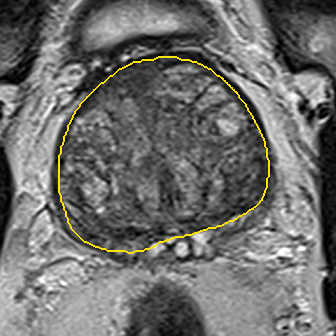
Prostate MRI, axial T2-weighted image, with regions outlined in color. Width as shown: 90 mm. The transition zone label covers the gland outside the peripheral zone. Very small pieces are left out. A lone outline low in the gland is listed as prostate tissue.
{"yellow": "transition zone (TZ)"}